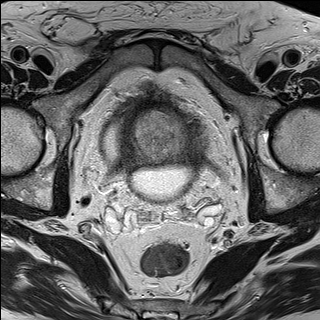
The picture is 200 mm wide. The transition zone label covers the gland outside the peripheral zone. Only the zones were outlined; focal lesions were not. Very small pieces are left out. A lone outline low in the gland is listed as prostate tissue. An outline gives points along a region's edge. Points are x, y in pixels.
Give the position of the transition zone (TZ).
Outline 150,108 171,111 185,127 185,147 174,158 148,161 132,140 133,120.
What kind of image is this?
Axial T2-weighted MRI of the prostate.